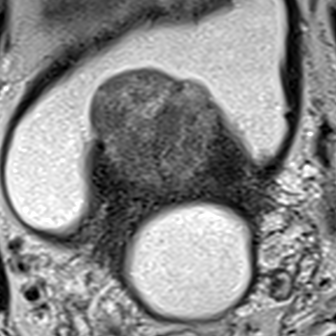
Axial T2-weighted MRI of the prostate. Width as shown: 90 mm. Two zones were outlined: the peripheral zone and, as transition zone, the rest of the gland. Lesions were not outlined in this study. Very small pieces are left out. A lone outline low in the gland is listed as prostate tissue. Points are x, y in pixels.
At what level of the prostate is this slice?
Base.
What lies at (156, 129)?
The transition zone (TZ).